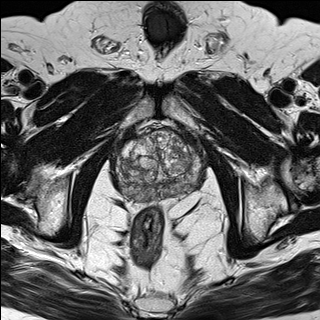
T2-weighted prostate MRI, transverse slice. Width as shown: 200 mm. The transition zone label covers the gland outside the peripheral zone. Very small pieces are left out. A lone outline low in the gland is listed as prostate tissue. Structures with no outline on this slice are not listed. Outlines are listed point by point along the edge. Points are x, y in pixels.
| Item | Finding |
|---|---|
| Level | mid-gland |
| Peripheral zone (PZ) | outline 191,147 201,161 201,174 197,184 191,190 161,200 137,200 130,198 121,188 117,176 117,158 121,160 125,174 134,183 140,185 162,184 181,178 189,171 192,164 |
| Transition zone | outline 155,129 172,130 189,143 192,168 185,176 172,183 133,184 123,173 119,150 129,140 |
| Transition zone share | about 65% of the gland's area |